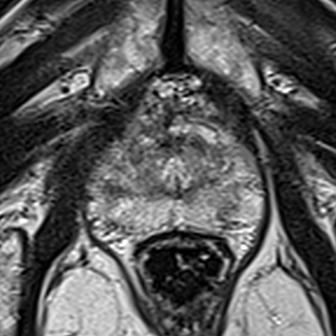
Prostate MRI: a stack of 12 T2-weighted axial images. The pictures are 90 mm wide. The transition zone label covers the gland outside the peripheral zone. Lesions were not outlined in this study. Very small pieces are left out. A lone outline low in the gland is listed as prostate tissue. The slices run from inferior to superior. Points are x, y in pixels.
Picture 1, apex. Position of the transition zone (TZ): (170, 163).
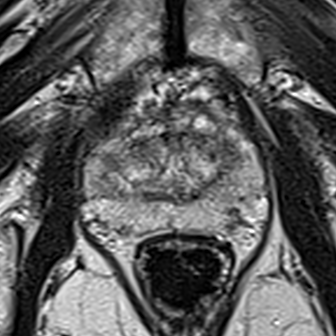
Picture 2, apex. Position of the transition zone (TZ): (179, 166).
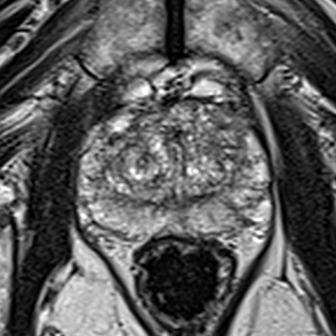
Picture 3, mid-gland. The transition zone (TZ) is at (186, 154).
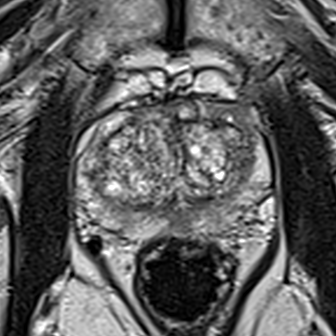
Picture 4, mid-gland. The transition zone (TZ) is at (182, 153).
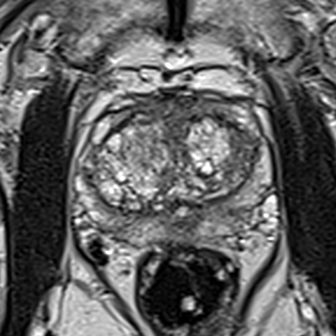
Picture 5, mid-gland. The transition zone (TZ) is at (166, 155).
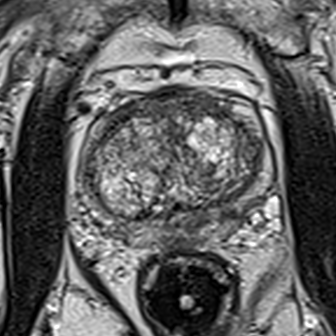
Picture 6, mid-gland. The transition zone (TZ) is at (182, 151).
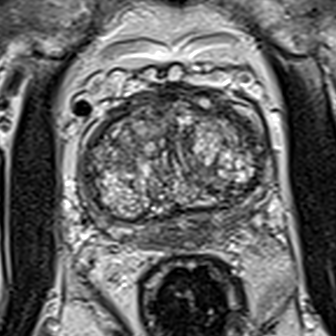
Picture 7, mid-gland. Position of the transition zone (TZ): (172, 150).
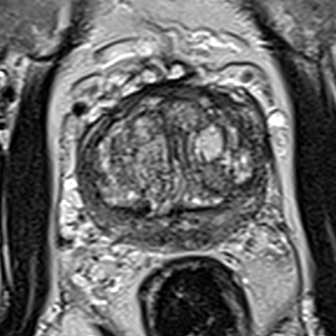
Picture 8, mid-gland. Position of the transition zone (TZ): (171, 149).
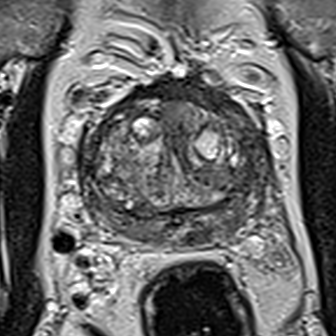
Picture 9, base. Position of the transition zone (TZ): (164, 149).
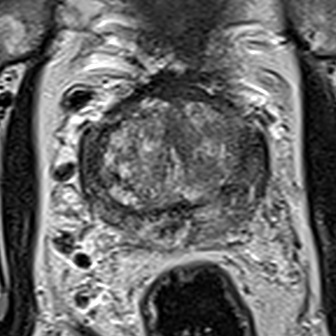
Picture 10, base. Transition zone (TZ): (175, 148).
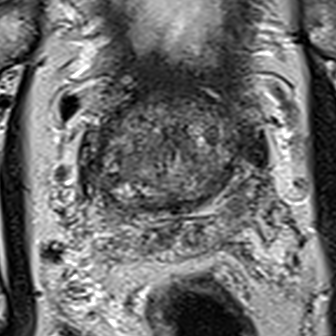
Picture 11, base. Transition zone (TZ): (169, 147).
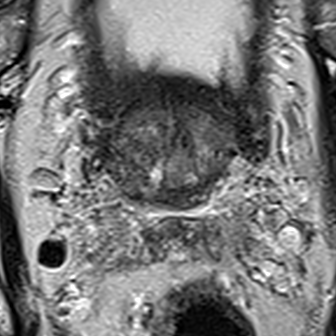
Picture 12, base. Position of the transition zone (TZ): (170, 146).
Largest cross-section: about 51 x 44 mm (transverse x anteroposterior). The transition zone accounts for about 60% of the outlined gland volume.